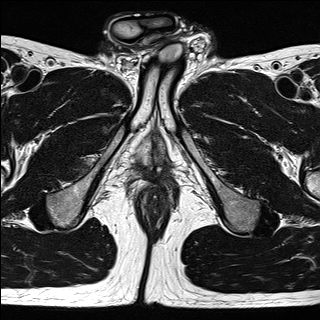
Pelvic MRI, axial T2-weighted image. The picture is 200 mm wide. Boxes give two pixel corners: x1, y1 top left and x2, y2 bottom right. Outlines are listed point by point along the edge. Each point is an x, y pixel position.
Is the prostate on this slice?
This slice does not pass through the prostate. The slice is inferior to the prostate apex.